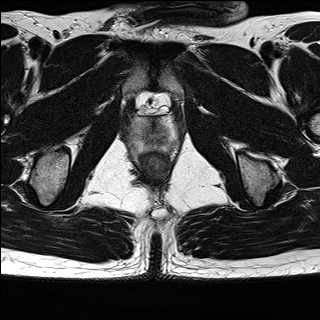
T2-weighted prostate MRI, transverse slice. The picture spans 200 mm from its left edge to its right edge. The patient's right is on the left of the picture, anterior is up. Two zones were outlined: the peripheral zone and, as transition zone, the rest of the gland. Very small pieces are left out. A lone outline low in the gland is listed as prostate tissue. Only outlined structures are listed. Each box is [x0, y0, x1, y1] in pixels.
Findings: Position of the peripheral zone: box [129, 116, 178, 153]. Position of the transition zone: box [144, 117, 168, 146]. On this slice the prostate is 31 mm wide and 23 mm front to back. The peripheral zone has higher T2 signal than the transition zone.